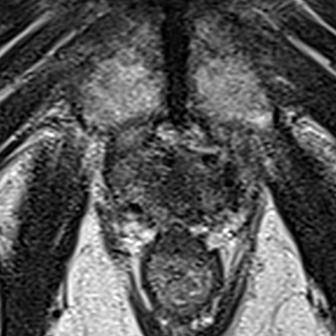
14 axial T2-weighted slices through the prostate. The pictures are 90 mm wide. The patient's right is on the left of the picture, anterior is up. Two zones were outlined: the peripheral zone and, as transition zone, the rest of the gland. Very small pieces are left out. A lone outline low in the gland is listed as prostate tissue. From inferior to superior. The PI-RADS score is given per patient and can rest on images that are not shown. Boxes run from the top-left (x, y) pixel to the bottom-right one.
Picture 1, apex. Outlined prostate tissue: box (153, 154) to (216, 215).
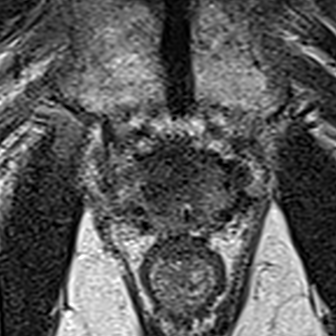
Picture 2, apex. Outlined prostate tissue: box (134, 145) to (237, 229).
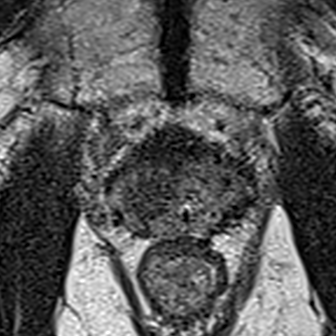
Picture 3, apex. Position of the transition zone (TZ): box (111, 128) to (249, 233).
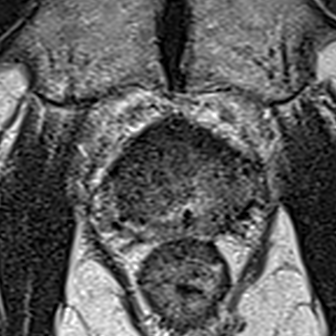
Picture 4, apex. The transition zone (TZ) is at box (111, 121) to (249, 231).
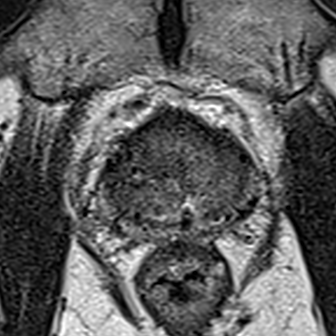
Picture 5, mid-gland. The transition zone (TZ) is at box (109, 114) to (246, 229).
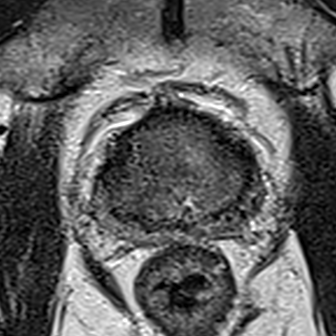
Picture 6, mid-gland. Transition zone (TZ): box (106, 107) to (249, 229).
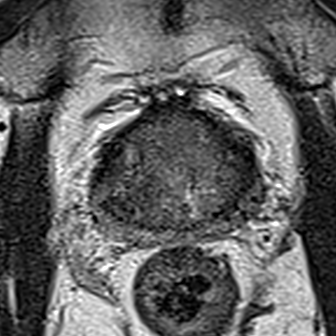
Picture 7, mid-gland. Position of the transition zone (TZ): box (102, 103) to (253, 231).
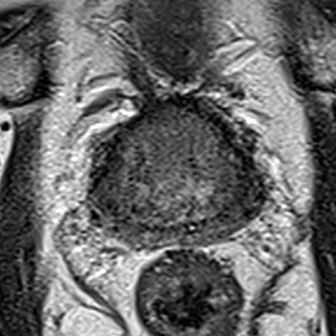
Picture 8, mid-gland. Position of the transition zone (TZ): box (95, 101) to (251, 233).
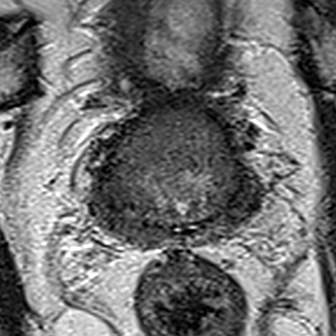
Picture 9, mid-gland. Transition zone (TZ): box (102, 105) to (244, 222).
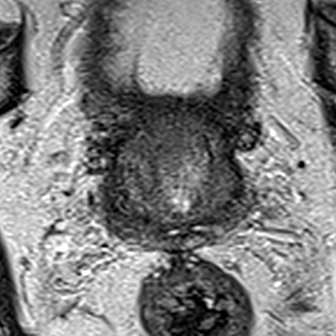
Picture 10, mid-gland. Transition zone (TZ): box (111, 110) to (239, 226).
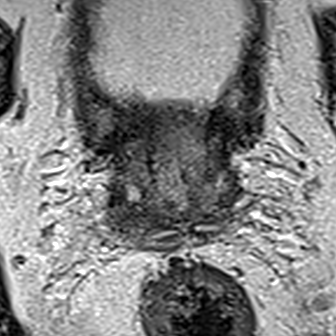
Picture 11, base. Transition zone (TZ): box (120, 112) to (235, 222).
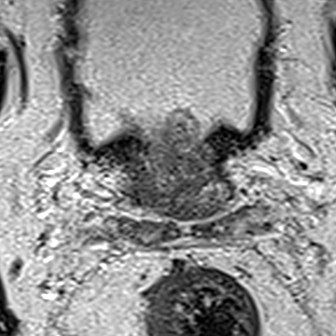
Picture 12, base. Transition zone (TZ): box (137, 114) to (225, 215).
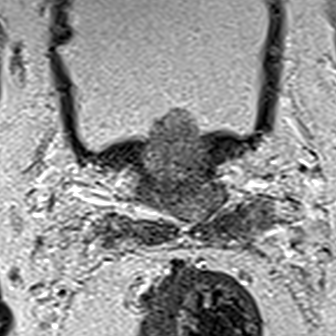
Picture 13, base. The transition zone (TZ) is at box (144, 112) to (216, 212).
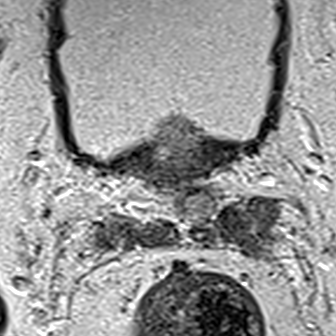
Picture 14, base. Position of the transition zone (TZ): box (153, 121) to (200, 170).
At its widest the gland measures about 49 mm transverse by 39 mm anteroposterior. Assessment category: PI-RADS 4 (clinically significant cancer likely).